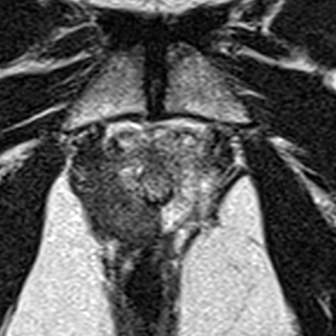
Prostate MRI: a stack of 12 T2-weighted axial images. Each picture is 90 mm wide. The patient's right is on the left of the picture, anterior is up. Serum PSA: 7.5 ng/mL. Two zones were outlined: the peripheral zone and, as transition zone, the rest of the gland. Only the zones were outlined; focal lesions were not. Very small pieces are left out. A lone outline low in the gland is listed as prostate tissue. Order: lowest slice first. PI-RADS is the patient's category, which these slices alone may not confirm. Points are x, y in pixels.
Picture 1, apex. Peripheral zone: (119, 198).
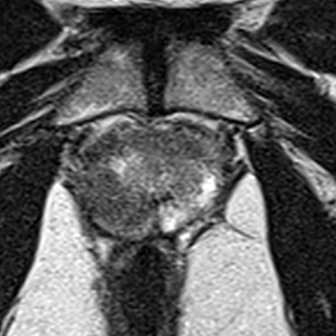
Picture 2, apex. Position of the peripheral zone: (113, 202).
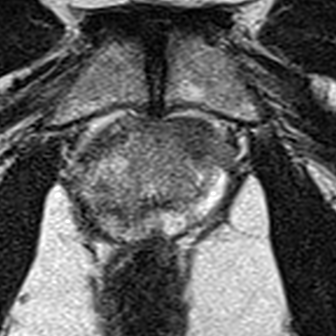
Picture 3, apex. Peripheral zone: (110, 214).
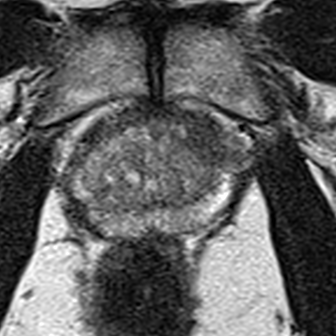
Picture 4, apex. Peripheral zone: (182, 217).
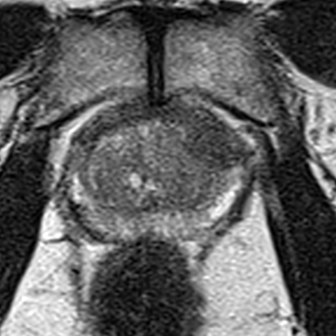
Picture 5, mid-gland. Position of the peripheral zone: (104, 219).
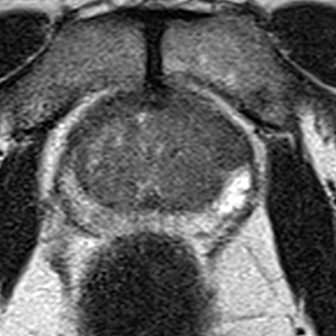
Picture 6, mid-gland. Position of the peripheral zone: (96, 217).
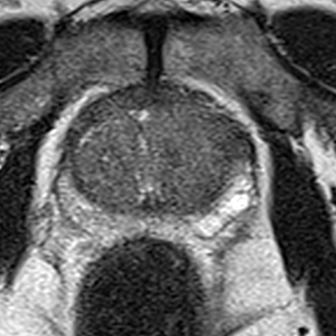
Picture 7, mid-gland. Position of the peripheral zone: (232, 198).
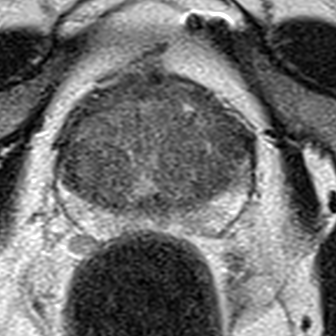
Picture 8, mid-gland. Position of the peripheral zone: (98, 218).
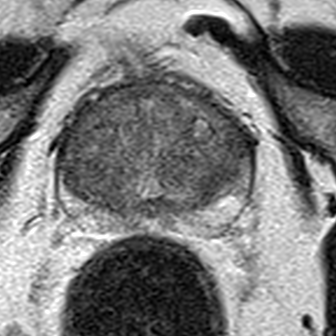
Picture 9, base. Peripheral zone: (211, 217).
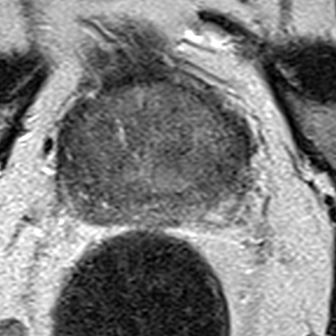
Picture 10, base. Peripheral zone: (204, 207).
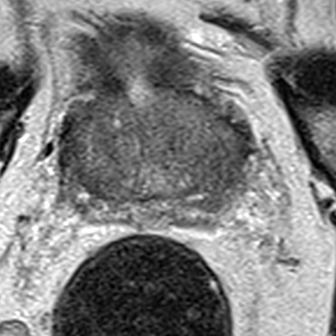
Picture 11, base. Position of the peripheral zone: (189, 208).
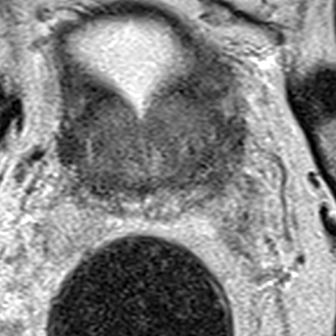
Picture 12, base. Position of the transition zone: (118, 151).
- At its widest the gland measures about 52 mm transverse by 41 mm anteroposterior.
- About 75% of the outlined gland is transition zone.
- The peripheral zone accounts for about 25% of the outlined gland volume.
- PI-RADS category: 4, clinically significant cancer likely.